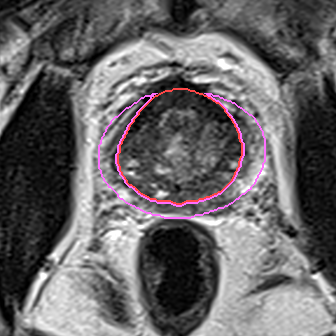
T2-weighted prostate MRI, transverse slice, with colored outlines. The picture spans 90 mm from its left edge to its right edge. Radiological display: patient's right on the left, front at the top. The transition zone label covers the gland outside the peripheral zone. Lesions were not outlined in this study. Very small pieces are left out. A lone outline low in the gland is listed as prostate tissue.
- Magenta: the peripheral zone (PZ).
- Red: the transition zone (TZ).
This slice is at the mid-gland. On this slice the prostate is 45 mm wide and 35 mm front to back. About 65% of the gland's area here is transition zone. The peripheral zone is hyperintense to the transition zone.